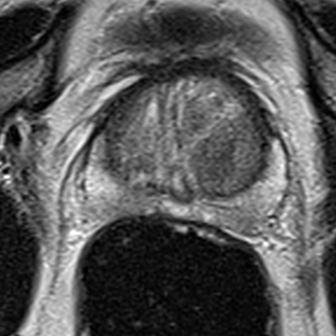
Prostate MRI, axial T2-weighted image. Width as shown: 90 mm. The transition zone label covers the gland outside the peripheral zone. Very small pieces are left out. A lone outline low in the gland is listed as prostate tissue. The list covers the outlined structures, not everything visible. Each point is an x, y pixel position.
This slice is at the mid-gland. Peripheral zone: (249, 210). Position of the transition zone: (200, 129).